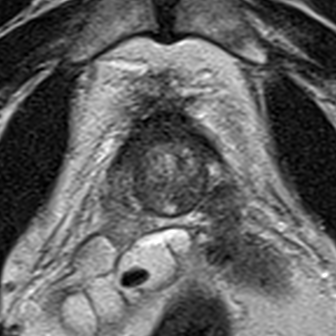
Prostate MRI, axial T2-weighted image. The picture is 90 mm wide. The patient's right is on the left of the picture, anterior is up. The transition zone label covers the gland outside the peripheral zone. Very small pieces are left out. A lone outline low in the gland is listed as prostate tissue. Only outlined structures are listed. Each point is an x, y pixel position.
Findings: The peripheral zone is at (127, 199). The transition zone is at (173, 178).